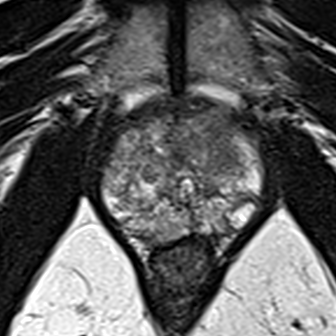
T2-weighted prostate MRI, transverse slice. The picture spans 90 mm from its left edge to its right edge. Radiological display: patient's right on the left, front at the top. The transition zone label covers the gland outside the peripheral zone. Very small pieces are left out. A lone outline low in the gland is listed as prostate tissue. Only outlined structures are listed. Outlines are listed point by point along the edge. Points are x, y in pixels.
Position of the peripheral zone (PZ): outline (234, 130) (245, 134) (255, 145) (264, 170) (259, 206) (237, 230) (216, 237) (190, 234) (166, 241) (145, 241) (126, 234) (108, 216) (101, 195) (103, 163) (108, 151) (125, 134) (133, 131) (119, 167) (119, 178) (126, 193) (154, 209) (190, 209) (220, 197) (236, 181) (241, 157) (238, 147) (229, 138). Position of the transition zone (TZ): outline (191, 112) (236, 127) (230, 138) (242, 165) (232, 191) (191, 210) (153, 210) (128, 198) (118, 166) (134, 127). The gland measures 44 mm transverse by 34 mm anteroposterior on this slice.